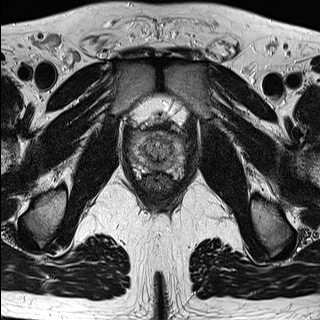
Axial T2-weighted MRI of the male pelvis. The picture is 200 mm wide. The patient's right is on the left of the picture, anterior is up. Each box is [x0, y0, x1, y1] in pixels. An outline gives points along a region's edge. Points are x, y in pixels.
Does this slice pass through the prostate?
Yes.
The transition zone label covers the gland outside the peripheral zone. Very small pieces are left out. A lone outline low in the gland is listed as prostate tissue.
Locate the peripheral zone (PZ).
Outline 147,131 149,131 148,139 145,142 144,149 146,154 151,159 157,161 165,160 171,154 172,151 171,143 174,139 177,140 179,146 179,154 175,163 170,168 162,171 148,168 133,154 132,151 133,142 142,133.
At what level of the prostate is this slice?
Apex.
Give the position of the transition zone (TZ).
Outline 149,131 165,132 175,138 171,144 171,155 166,160 156,161 146,155 144,144.